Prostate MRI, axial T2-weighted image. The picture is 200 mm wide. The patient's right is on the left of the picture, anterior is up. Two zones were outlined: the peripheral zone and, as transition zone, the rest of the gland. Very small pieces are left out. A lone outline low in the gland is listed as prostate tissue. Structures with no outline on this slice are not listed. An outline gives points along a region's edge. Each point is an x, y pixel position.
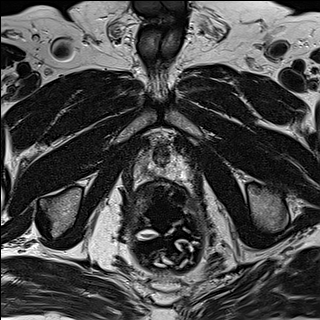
{"level": "apex", "peripheral zone": "outline 151,150 150,159 155,166 167,166 172,164 176,159 175,151 178,152 189,166 189,177 186,179 176,179 152,170 145,161 145,156", "transition zone": "outline 158,146 168,146 176,152 176,160 173,164 155,166 151,162 150,153 153,148", "peripheral zone signal": "hyperintense to the transition zone"}